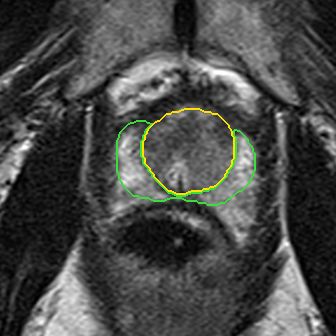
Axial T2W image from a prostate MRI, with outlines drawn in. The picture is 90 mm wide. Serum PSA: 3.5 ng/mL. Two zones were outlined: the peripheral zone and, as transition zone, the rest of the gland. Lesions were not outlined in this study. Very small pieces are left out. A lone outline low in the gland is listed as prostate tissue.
Green: the peripheral zone (PZ). The yellow line outlines the transition zone.
This slice is at the apex. The gland measures 38 mm transverse by 26 mm anteroposterior on this slice. The peripheral zone is hyperintense to the transition zone.